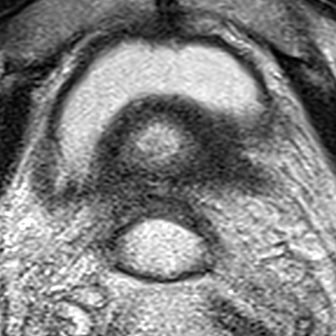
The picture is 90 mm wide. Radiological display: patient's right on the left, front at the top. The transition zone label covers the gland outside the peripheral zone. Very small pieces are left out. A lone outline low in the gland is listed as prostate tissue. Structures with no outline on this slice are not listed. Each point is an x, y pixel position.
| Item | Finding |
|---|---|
| Study | T2-weighted prostate MRI, transverse slice |
| Level | base |
| Transition zone | (160, 148) |